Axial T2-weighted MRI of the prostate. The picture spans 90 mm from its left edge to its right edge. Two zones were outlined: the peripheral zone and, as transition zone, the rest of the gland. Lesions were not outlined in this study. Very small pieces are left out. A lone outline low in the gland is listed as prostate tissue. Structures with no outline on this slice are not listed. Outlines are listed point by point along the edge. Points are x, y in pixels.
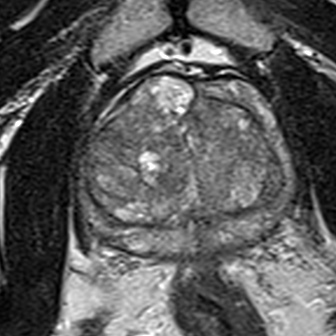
Level: mid-gland. Position of the peripheral zone (PZ): outline 211,79 245,81 263,91 273,103 285,148 294,166 294,197 273,228 229,252 180,259 138,256 108,240 100,227 91,221 79,194 82,176 98,208 125,226 203,224 227,212 256,210 278,188 280,160 268,136 239,105 198,87 197,82. The transition zone is at outline 159,76 198,83 256,119 281,159 281,183 265,206 165,227 124,227 97,209 83,181 88,149 126,96.